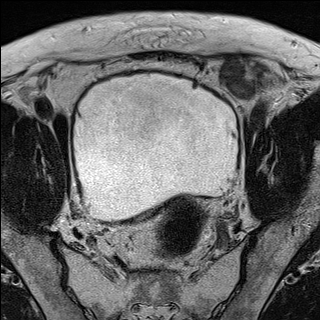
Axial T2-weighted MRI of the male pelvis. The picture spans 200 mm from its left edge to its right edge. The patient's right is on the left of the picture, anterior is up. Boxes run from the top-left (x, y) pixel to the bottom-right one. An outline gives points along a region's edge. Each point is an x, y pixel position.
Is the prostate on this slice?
The prostate is not on this slice. The slice lies above the base of the gland.